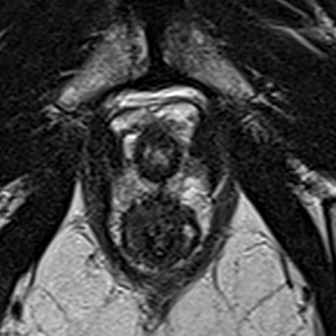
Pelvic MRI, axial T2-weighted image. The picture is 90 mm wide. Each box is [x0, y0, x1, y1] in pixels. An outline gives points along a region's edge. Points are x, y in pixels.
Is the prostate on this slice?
No. The slice is inferior to the prostate apex.